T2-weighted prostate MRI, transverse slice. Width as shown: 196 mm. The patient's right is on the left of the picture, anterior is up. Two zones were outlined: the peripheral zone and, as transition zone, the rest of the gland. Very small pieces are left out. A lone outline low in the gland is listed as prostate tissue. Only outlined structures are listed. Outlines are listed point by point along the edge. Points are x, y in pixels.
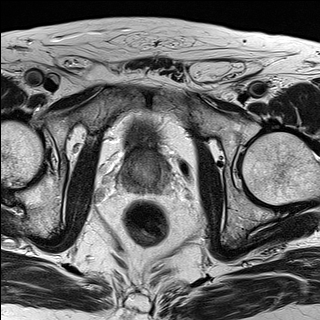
- The slice passes through the prostate at the base.
- Transition zone (TZ): outline (140, 149) (158, 155) (168, 166) (169, 180) (159, 194) (135, 194) (121, 183) (124, 160).